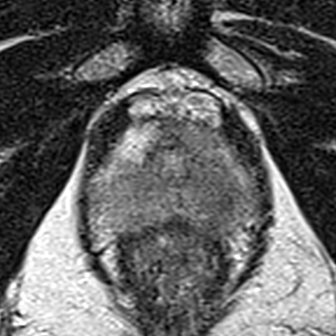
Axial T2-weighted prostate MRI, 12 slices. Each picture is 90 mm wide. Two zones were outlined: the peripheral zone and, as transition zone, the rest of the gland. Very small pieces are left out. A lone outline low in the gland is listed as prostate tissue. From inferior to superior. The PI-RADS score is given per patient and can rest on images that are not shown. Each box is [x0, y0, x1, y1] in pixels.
Picture 1, apex. Position of the transition zone: box [147, 134, 189, 190].
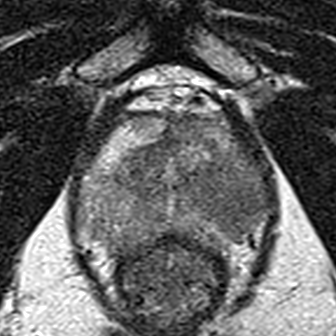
Picture 2, mid-gland. Transition zone: box [114, 139, 225, 206].
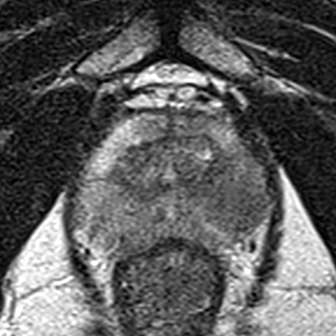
Picture 3, mid-gland. Position of the transition zone: box [115, 139, 223, 202].
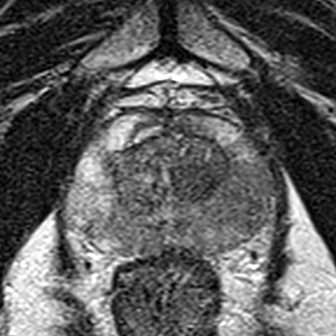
Picture 4, mid-gland. Position of the transition zone: box [110, 127, 228, 213].
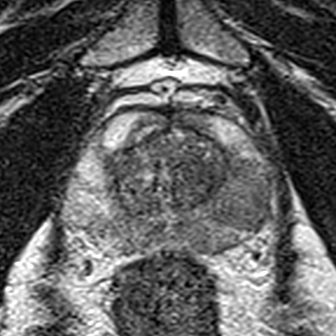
Picture 5, mid-gland. The transition zone is at box [107, 125, 224, 217].
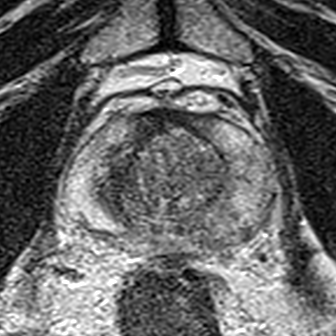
Picture 6, mid-gland. Position of the transition zone: box [96, 123, 224, 234].
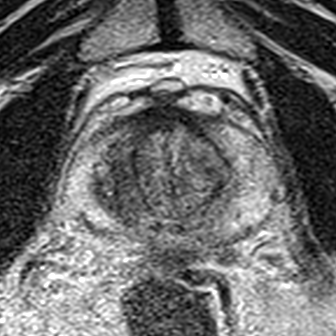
Picture 7, mid-gland. Position of the transition zone: box [96, 115, 229, 237].
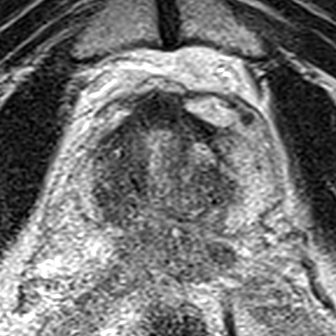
Picture 8, mid-gland. Position of the transition zone: box [96, 113, 235, 225].
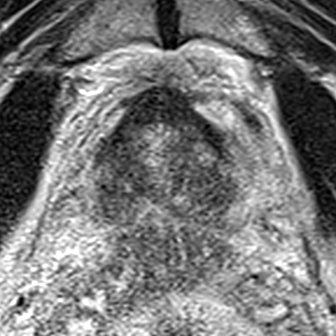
Picture 9, base. Transition zone: box [96, 101, 240, 225].
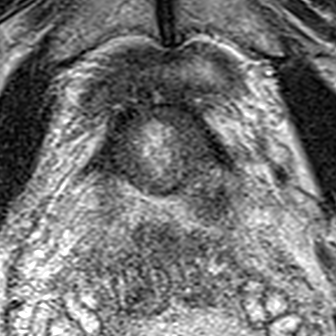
Picture 10, base. Position of the transition zone: box [110, 104, 215, 192].
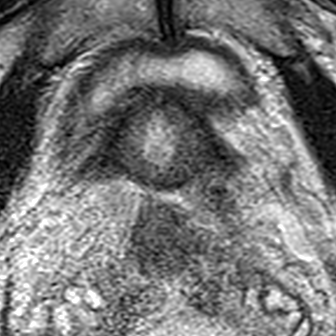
Picture 11, base. Transition zone: box [119, 95, 215, 185].
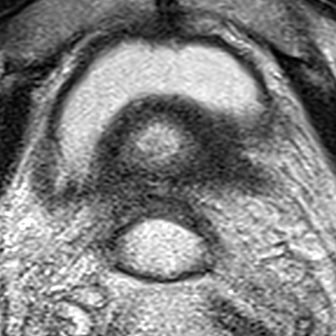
Picture 12, base. Transition zone: box [131, 120, 189, 174].
Summary: Largest cross-section: about 55 x 39 mm (transverse x anteroposterior). About 45% of the outlined gland is transition zone. The peripheral zone accounts for about 55% of the outlined gland volume. Assessment category: PI-RADS 5 (clinically significant cancer highly likely).